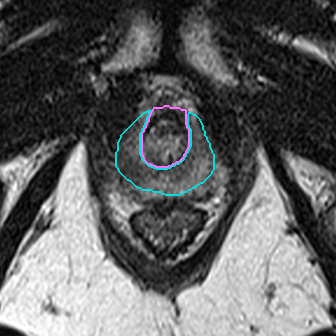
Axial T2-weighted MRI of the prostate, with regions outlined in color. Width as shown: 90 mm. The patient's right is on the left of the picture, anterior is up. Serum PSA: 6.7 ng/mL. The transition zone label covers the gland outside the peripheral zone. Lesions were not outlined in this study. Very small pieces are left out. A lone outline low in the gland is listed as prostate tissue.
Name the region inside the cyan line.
The peripheral zone.
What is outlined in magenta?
The transition zone (TZ).
The slice passes through the prostate at the apex.